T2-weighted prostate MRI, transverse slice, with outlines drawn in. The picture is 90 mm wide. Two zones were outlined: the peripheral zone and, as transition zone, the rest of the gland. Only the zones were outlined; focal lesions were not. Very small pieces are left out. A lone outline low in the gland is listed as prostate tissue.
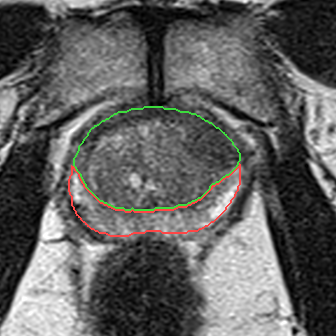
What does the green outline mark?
The transition zone (TZ).
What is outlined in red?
The peripheral zone (PZ).